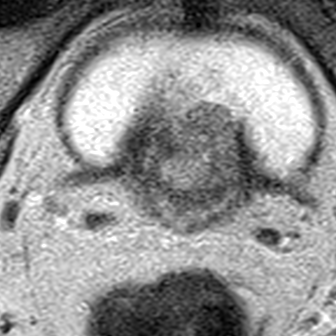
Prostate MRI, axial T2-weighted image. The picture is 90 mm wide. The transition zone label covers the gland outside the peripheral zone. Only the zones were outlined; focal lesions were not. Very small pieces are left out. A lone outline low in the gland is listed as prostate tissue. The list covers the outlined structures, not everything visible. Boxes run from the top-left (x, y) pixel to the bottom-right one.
Level: base. Position of the transition zone (TZ): box (140, 104) to (250, 228).